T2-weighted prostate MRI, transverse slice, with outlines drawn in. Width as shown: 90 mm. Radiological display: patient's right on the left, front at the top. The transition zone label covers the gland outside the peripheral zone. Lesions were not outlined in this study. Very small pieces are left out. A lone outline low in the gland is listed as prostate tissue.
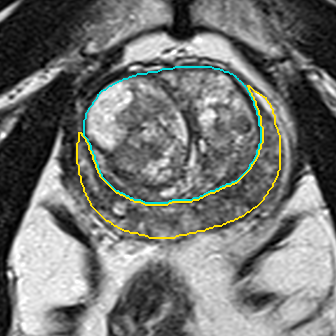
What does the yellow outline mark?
The peripheral zone (PZ).
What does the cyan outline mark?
The transition zone.